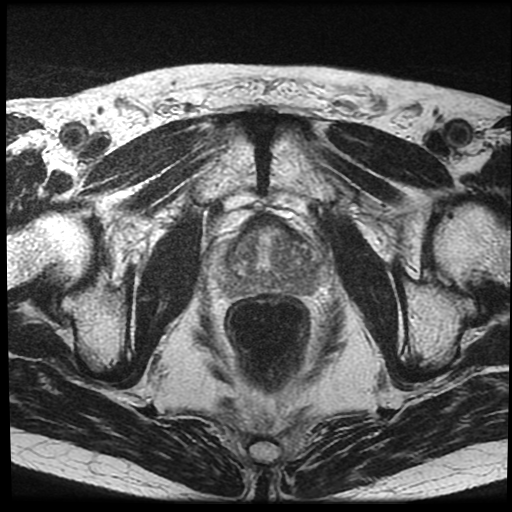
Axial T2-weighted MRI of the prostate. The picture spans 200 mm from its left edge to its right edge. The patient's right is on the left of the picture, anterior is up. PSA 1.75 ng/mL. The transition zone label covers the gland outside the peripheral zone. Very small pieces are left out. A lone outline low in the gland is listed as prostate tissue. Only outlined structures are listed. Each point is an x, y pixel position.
Findings: Peripheral zone: (308, 282). Position of the transition zone: (266, 247). The gland measures 41 mm transverse by 31 mm anteroposterior on this slice. The transition zone makes up about 65% of the gland's cross-section.